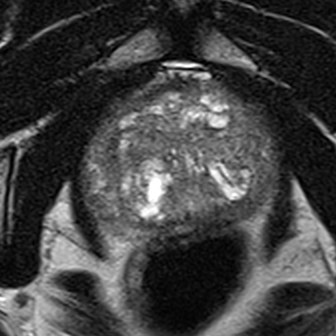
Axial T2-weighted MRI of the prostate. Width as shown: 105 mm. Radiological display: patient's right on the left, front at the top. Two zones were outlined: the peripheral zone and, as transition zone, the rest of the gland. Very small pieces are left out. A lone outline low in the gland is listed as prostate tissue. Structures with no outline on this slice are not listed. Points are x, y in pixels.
{"peripheral zone": "(242, 211)", "transition zone": "(188, 150)"}